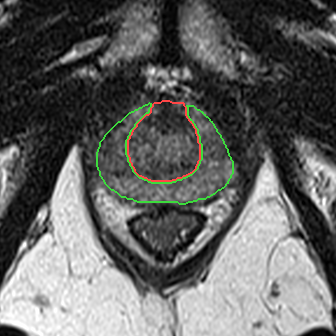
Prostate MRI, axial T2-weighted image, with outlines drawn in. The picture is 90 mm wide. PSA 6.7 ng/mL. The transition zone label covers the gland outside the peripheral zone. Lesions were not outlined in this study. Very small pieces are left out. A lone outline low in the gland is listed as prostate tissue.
{"green": "peripheral zone", "red": "transition zone"}